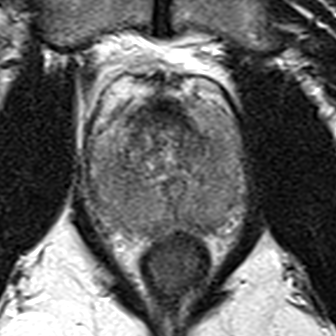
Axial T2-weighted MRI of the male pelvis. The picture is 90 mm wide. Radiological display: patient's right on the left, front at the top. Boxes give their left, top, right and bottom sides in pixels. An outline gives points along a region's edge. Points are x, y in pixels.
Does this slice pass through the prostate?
Yes.
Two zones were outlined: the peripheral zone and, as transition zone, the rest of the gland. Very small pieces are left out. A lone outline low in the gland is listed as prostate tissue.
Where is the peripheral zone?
Outline (187, 94) (216, 100) (237, 121) (242, 217) (227, 235) (171, 233) (150, 242) (126, 242) (102, 223) (88, 197) (93, 139) (116, 114) (136, 105) (125, 152) (130, 173) (152, 183) (196, 179) (207, 167) (207, 146) (184, 111).
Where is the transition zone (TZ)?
Outline (164, 97) (185, 100) (186, 114) (204, 137) (207, 168) (197, 179) (151, 183) (135, 179) (128, 169) (125, 152) (137, 105).
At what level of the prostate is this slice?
Mid-gland.